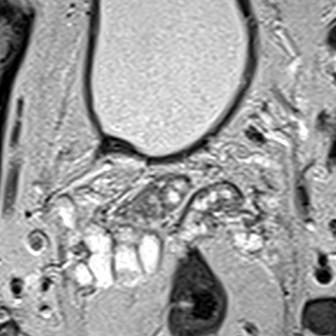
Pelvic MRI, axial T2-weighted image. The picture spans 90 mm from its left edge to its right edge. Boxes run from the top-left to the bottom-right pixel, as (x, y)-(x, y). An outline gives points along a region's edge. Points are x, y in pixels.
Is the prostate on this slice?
The prostate is not on this slice. The slice is superior to the prostate base.